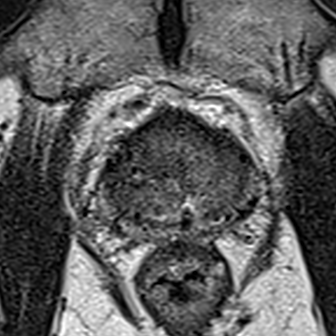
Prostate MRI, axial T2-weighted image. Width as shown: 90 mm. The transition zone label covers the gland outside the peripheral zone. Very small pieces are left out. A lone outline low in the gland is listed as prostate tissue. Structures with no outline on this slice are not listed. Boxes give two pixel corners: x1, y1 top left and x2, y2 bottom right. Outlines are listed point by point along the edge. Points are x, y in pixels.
Findings: Peripheral zone (PZ): outline 247,167 255,168 265,183 260,205 246,219 196,243 143,243 111,228 97,214 95,197 100,185 106,183 114,202 132,217 163,229 203,226 229,212 242,199. Position of the transition zone: box x1=109 y1=114 x2=246 y2=229. The gland measures 46 mm transverse by 34 mm anteroposterior on this slice.